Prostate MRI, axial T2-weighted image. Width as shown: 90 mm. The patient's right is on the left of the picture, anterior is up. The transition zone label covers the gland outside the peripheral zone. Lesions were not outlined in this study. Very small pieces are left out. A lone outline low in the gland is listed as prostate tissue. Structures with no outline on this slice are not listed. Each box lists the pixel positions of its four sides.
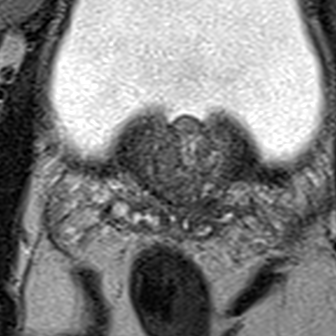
The slice passes through the prostate at the base. The transition zone is at box left=134, top=121, right=239, bottom=204.